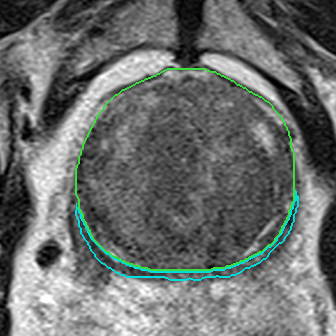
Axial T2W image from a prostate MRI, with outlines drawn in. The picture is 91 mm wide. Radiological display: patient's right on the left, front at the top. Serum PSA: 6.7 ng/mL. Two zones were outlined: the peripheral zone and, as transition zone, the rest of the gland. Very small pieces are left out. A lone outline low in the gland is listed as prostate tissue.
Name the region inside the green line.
The transition zone (TZ).
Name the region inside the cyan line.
The peripheral zone (PZ).